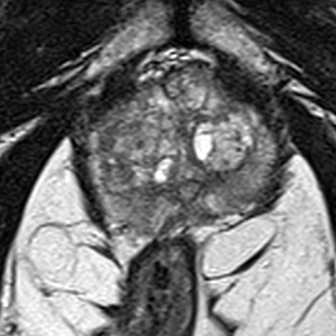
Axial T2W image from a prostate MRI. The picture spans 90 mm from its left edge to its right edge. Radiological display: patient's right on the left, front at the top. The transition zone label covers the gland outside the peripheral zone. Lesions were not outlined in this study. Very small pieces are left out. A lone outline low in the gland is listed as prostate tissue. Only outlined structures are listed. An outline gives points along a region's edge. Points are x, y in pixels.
- Position of the peripheral zone: outline (256, 113) (269, 127) (274, 142) (274, 161) (257, 197) (234, 215) (196, 227) (153, 229) (125, 220) (111, 211) (94, 186) (90, 171) (93, 129) (109, 168) (121, 180) (138, 192) (168, 194) (210, 187) (242, 173) (255, 160) (262, 144) (262, 130).
- Transition zone: outline (172, 74) (208, 77) (249, 103) (263, 145) (244, 174) (217, 186) (144, 195) (108, 170) (96, 120) (113, 100).
- About 70% of the gland's area here is transition zone.